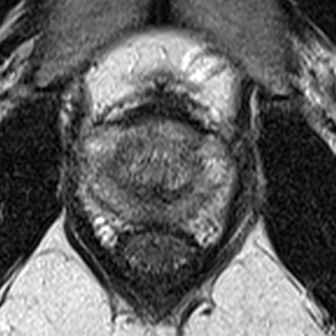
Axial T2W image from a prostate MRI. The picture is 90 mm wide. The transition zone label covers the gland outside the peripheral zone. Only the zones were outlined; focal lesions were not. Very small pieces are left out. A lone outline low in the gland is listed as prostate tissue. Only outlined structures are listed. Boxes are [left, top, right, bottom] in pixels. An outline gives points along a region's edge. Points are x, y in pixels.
Findings: Peripheral zone (PZ): outline 123,128 124,143 115,159 115,177 128,192 154,202 171,202 194,184 201,172 199,136 204,137 215,149 220,163 218,186 206,204 175,223 116,216 92,192 87,161 103,137. Position of the transition zone: box [115, 120, 201, 202]. About 55% of the gland's area here is transition zone.